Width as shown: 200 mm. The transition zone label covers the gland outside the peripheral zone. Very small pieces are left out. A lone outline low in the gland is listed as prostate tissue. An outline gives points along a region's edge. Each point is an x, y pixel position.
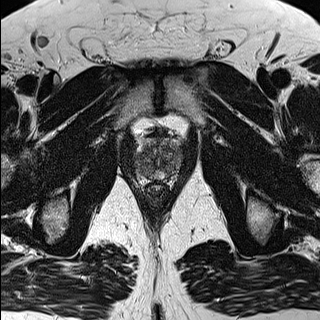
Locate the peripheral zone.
Outline 145,141 157,141 150,144 145,151 145,158 147,162 154,167 163,167 169,164 174,157 174,150 172,146 166,141 172,141 177,144 181,150 181,164 178,169 170,176 158,181 150,180 139,173 135,167 135,155 139,145.
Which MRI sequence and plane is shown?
Axial T2W image from a prostate MRI.
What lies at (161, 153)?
The transition zone.